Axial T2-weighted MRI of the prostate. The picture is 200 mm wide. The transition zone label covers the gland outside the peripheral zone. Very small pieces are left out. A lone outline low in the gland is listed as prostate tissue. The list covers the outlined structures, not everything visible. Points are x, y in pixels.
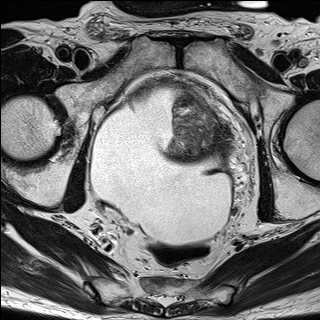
- This slice is at the base.
- Position of the transition zone (TZ): (193, 125).